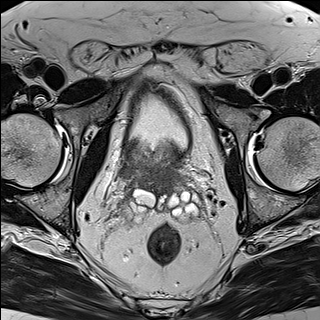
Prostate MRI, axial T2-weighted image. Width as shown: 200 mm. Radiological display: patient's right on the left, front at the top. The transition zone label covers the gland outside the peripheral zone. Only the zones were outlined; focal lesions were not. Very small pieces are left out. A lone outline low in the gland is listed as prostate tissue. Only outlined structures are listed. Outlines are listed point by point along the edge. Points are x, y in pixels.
This slice is at the base. Transition zone: outline 160,143 168,143 173,148 173,166 161,175 144,172 135,162 133,155 135,147 142,144 153,148.